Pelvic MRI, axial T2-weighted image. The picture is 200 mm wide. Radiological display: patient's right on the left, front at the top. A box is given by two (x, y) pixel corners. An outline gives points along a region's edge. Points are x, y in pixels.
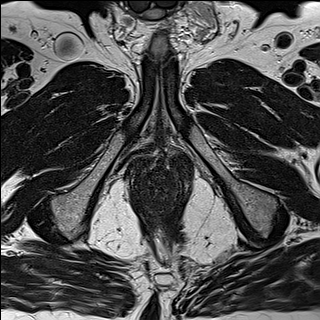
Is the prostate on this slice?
No. The slice is inferior to the prostate apex.